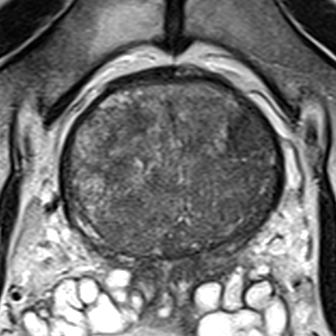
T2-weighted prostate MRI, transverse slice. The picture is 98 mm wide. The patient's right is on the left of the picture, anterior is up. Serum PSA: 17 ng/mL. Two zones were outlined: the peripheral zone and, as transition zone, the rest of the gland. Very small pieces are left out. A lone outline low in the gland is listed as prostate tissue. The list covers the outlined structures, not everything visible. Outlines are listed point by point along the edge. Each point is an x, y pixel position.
{"peripheral zone": "outline (73, 211) (79, 215) (81, 220) (102, 243) (102, 247) (93, 243) (81, 231) (79, 225) (75, 221)", "transition zone": "outline (167, 67) (204, 70) (252, 102) (280, 144) (282, 189) (265, 220) (223, 246) (182, 259) (123, 257) (105, 250) (69, 207) (63, 153) (99, 97)", "gland size": "63 x 55 mm (transverse x anteroposterior)"}